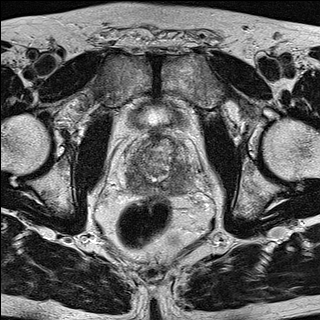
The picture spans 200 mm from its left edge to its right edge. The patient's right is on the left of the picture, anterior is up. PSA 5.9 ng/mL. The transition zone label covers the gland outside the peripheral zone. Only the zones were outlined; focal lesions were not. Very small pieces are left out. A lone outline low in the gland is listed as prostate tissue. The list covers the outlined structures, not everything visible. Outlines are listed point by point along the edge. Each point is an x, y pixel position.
- Axial T2-weighted MRI of the prostate.
- The peripheral zone is at outline 148,135 155,135 155,139 136,159 136,168 140,175 156,185 162,185 171,178 175,153 173,140 189,152 195,165 195,185 188,193 175,196 147,195 128,191 121,186 118,177 119,155 130,142.
- The transition zone is at outline 155,135 172,139 175,147 173,174 163,185 147,182 136,169 137,156.
- On this slice the prostate is 49 mm wide and 38 mm front to back.